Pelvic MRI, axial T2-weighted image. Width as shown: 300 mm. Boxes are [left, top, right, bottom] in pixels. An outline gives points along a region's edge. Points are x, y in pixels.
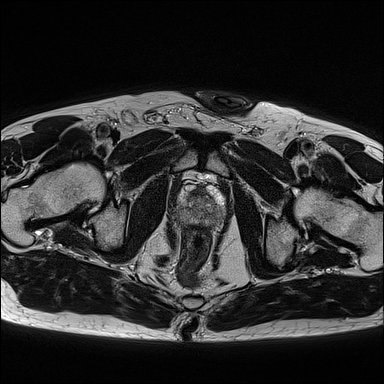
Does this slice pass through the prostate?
Yes.
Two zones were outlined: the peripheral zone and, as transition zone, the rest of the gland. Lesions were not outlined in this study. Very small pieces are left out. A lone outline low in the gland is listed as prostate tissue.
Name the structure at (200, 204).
The transition zone (TZ).
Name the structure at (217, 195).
The peripheral zone.